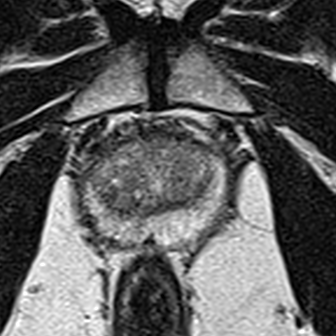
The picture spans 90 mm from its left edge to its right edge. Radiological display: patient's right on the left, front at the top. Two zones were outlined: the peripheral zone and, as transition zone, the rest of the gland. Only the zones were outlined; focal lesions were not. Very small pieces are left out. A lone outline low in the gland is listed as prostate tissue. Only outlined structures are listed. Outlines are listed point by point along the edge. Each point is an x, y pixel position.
Axial T2-weighted MRI of the prostate. The slice passes through the prostate at the apex. The peripheral zone (PZ) is at outline 210,154 226,168 226,200 210,228 191,242 179,247 124,247 103,233 88,210 87,183 109,210 133,217 152,217 183,207 207,185. Transition zone (TZ): outline 147,136 210,150 208,186 188,206 153,218 107,211 87,173 106,151. The gland measures 38 mm transverse by 29 mm anteroposterior on this slice. About 60% of the gland's area here is transition zone. The peripheral zone has higher T2 signal than the transition zone.